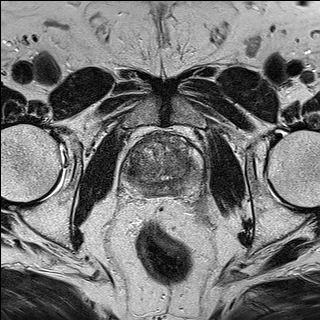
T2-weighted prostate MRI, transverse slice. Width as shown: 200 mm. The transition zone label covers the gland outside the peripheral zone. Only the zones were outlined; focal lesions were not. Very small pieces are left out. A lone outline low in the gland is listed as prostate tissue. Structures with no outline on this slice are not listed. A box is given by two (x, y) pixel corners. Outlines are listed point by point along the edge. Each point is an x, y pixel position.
{"level": "mid-gland", "peripheral zone (PZ)": "outline (189, 143) (205, 161) (203, 189) (199, 202) (188, 202) (172, 196) (135, 199) (123, 192) (119, 175) (123, 160) (132, 150) (129, 170) (133, 178) (141, 184) (162, 184) (180, 178) (187, 171)", "transition zone": "box (129, 132)-(189, 184)", "transition zone share": "about 55% of the gland's area"}